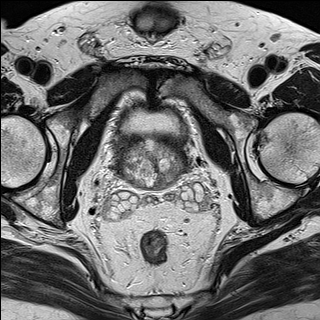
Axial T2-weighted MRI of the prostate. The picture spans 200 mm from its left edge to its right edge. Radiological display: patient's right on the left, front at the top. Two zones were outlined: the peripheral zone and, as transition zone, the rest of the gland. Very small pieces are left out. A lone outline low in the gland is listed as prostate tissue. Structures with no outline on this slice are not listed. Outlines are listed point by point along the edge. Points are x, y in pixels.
This slice is at the base. Position of the transition zone: outline (147, 136) (169, 143) (182, 159) (180, 176) (167, 186) (137, 186) (122, 172) (127, 146).